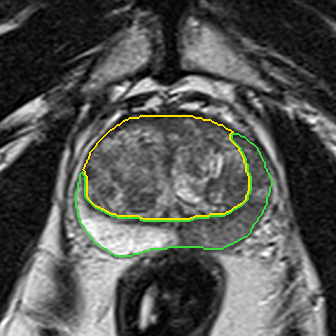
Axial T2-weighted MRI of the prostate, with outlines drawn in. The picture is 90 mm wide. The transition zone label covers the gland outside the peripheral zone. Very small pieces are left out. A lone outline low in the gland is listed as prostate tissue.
Outlined in green: the peripheral zone (PZ). Outlined in yellow: the transition zone (TZ).
The gland measures 53 mm transverse by 38 mm anteroposterior on this slice. About 65% of the gland's area here is transition zone.